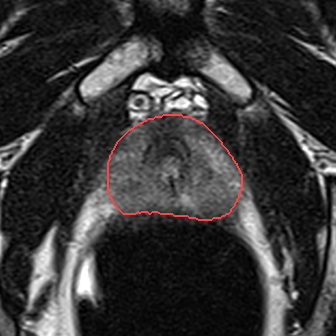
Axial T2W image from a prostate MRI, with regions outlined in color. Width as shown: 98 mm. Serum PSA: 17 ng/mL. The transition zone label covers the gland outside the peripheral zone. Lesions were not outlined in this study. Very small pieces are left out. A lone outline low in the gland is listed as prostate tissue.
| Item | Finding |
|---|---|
| Red | prostate tissue |
Level: apex.